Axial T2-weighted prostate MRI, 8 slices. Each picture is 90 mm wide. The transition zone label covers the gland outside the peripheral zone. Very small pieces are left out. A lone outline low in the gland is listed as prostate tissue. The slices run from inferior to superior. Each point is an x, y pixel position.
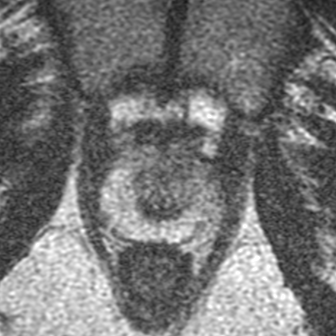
Picture 1, apex. Position of the peripheral zone: (117, 204).
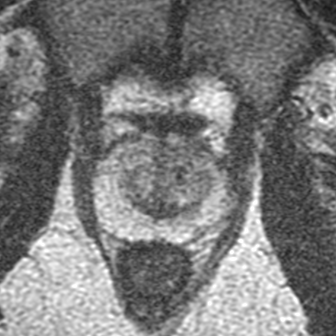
Picture 2, apex. The peripheral zone is at (114, 211).
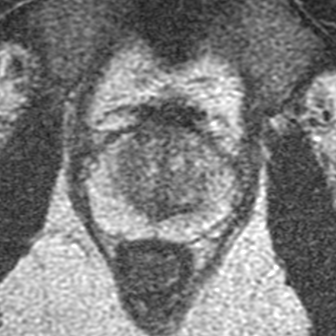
Picture 3, mid-gland. Peripheral zone: (112, 210).
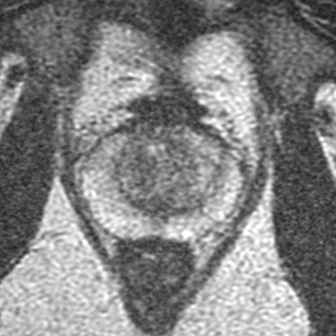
Picture 4, mid-gland. The peripheral zone is at (117, 214).
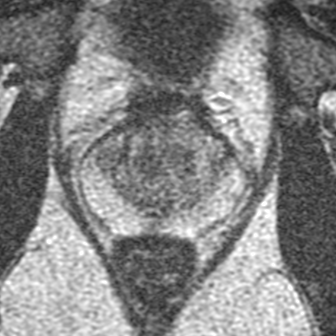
Picture 5, mid-gland. Peripheral zone: (97, 196).
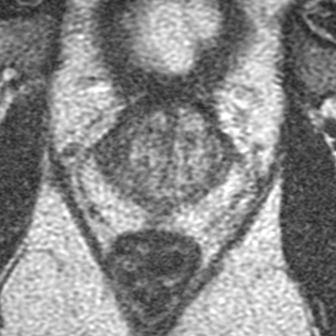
Picture 6, mid-gland. The peripheral zone is at (221, 199).
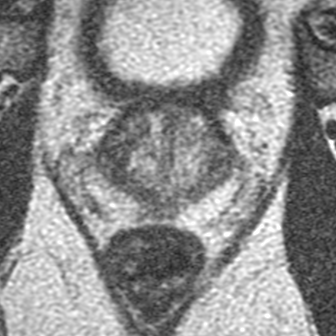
Picture 7, base. The peripheral zone is at (105, 196).
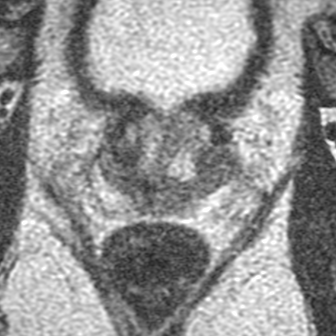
Picture 8, base. Peripheral zone: (108, 198).
Summary: At its widest the gland measures about 45 mm transverse by 34 mm anteroposterior. About 60% of the outlined gland is transition zone.